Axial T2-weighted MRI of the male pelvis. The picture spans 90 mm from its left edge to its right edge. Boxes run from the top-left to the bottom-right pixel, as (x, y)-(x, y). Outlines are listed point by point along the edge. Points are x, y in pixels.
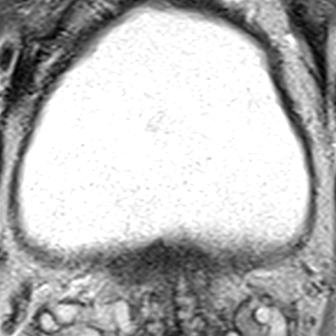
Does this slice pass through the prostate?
No. The slice lies above the base of the gland.